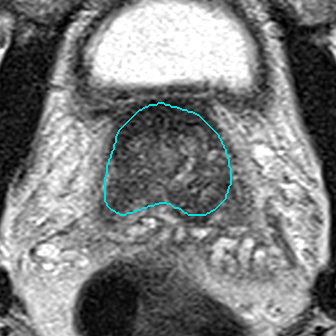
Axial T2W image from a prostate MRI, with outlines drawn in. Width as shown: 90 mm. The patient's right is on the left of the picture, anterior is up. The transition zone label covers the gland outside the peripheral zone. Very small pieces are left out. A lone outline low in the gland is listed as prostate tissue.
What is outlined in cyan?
The transition zone.
This slice is at the base.